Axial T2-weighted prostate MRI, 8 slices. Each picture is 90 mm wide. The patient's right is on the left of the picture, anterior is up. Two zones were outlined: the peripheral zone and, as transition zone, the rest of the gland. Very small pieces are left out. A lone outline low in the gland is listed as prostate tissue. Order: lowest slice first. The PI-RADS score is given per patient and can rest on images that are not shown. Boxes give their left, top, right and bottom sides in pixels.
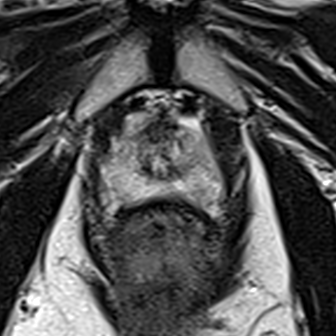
Picture 1, apex. Position of the transition zone (TZ): box left=135, top=122, right=189, bottom=180.
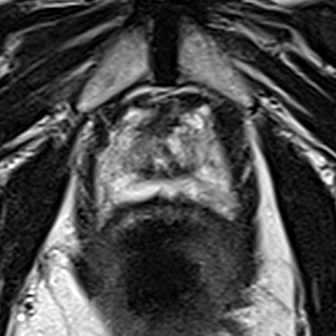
Picture 2, apex. Position of the transition zone (TZ): box left=126, top=115, right=197, bottom=182.
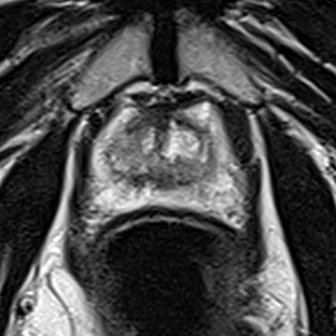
Picture 3, mid-gland. Transition zone (TZ): box left=110, top=108, right=212, bottom=189.
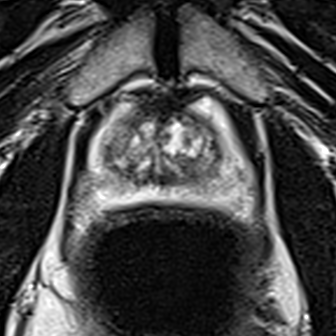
Picture 4, mid-gland. The transition zone (TZ) is at box left=105, top=105, right=219, bottom=187.
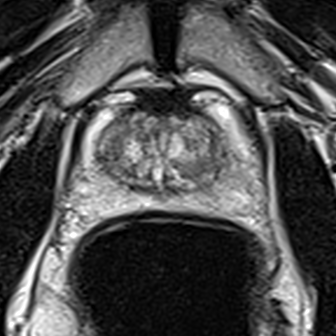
Picture 5, mid-gland. Transition zone (TZ): box left=98, top=108, right=226, bottom=194.
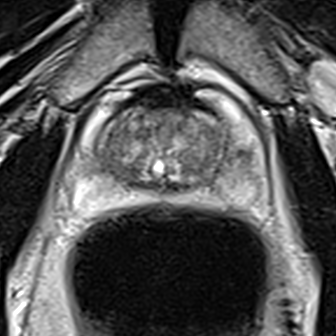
Picture 6, mid-gland. Transition zone (TZ): box left=98, top=105, right=229, bottom=192.
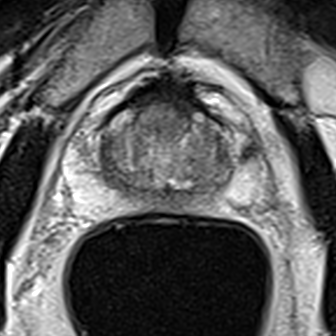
Picture 7. Position of the transition zone (TZ): box left=100, top=103, right=233, bottom=196.
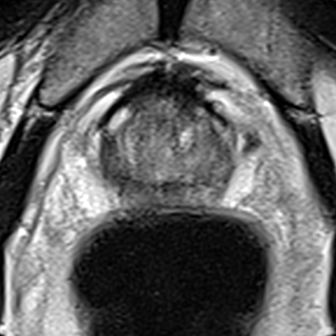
Picture 8. Position of the transition zone (TZ): box left=98, top=101, right=231, bottom=187.
- At its widest the gland measures about 50 mm transverse by 29 mm anteroposterior.
- About 55% of the outlined gland is transition zone.
- PI-RADS category: 4, clinically significant cancer likely.